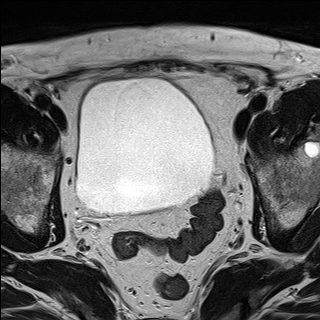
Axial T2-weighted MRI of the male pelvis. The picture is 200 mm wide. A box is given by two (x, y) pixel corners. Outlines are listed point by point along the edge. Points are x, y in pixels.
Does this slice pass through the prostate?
The prostate is not on this slice. The slice lies above the base of the gland.